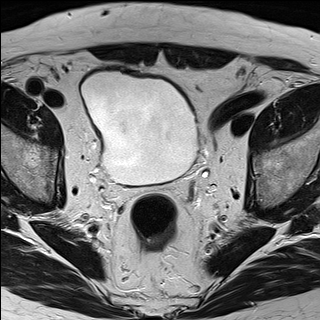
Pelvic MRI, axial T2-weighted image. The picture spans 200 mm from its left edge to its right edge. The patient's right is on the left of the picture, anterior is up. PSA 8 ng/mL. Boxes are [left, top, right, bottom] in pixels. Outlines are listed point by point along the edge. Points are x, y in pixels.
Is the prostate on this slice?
No. The slice lies above the base of the gland.